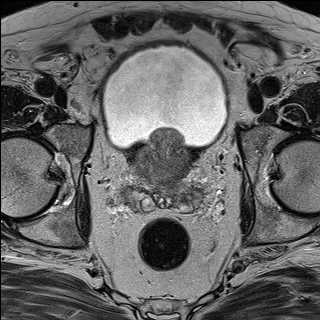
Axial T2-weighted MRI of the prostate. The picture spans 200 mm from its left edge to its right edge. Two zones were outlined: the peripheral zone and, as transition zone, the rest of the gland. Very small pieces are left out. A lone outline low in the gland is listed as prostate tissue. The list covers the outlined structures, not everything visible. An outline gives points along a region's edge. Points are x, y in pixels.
Findings: This slice is at the base. Transition zone: outline 160,128 178,131 189,156 185,171 177,179 166,182 147,178 136,164 136,155.